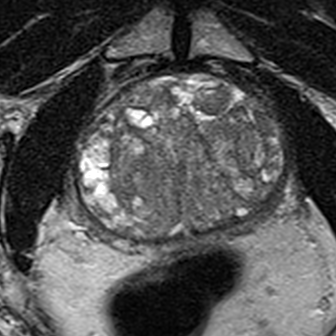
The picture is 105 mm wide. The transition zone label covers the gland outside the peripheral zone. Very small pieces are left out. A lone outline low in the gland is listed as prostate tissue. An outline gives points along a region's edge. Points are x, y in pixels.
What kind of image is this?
Prostate MRI, axial T2-weighted image.
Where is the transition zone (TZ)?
Outline 185,68 245,87 275,115 289,143 284,182 261,211 212,232 115,238 77,196 77,142 116,91.
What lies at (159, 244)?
The peripheral zone.